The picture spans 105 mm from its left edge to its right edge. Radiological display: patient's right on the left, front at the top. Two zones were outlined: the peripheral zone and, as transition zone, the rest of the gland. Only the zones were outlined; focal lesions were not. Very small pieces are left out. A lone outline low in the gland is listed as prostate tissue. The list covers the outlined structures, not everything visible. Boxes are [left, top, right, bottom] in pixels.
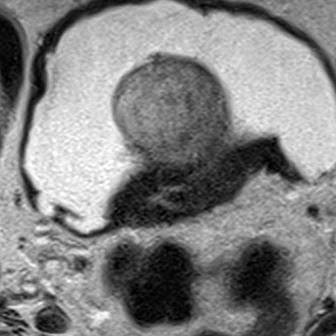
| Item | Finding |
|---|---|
| Study | Prostate MRI, axial T2-weighted image |
| Level | base |
| Transition zone | box [113, 56, 227, 170] |